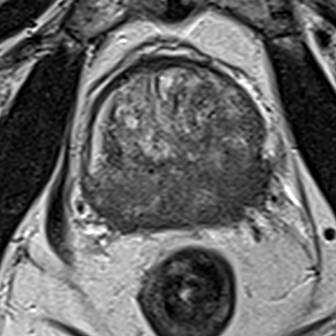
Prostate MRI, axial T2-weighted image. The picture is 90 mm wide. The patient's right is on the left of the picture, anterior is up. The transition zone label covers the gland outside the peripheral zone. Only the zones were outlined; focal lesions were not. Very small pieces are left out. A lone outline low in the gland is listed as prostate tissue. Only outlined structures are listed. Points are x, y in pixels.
Level: mid-gland. The peripheral zone is at (132, 195). Transition zone: (169, 110). On this slice the prostate is 48 mm wide and 46 mm front to back.